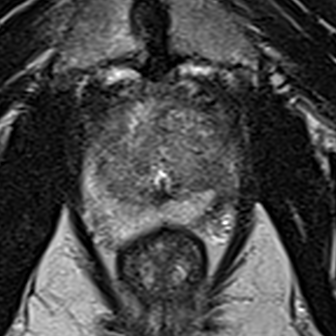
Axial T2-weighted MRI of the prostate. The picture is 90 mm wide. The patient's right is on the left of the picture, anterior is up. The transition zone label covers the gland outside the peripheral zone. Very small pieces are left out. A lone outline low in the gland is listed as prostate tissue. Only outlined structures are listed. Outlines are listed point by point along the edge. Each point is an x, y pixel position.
- This slice is at the apex.
- Peripheral zone: outline 217,127 233,148 233,177 209,217 184,231 155,231 126,248 107,245 93,235 81,202 81,165 88,144 101,129 100,162 107,183 122,196 141,199 198,185 219,159.
- Transition zone (TZ): outline 140,93 193,100 217,124 220,160 200,186 132,200 106,185 101,135 120,102.
- The transition zone makes up about 55% of the gland's cross-section.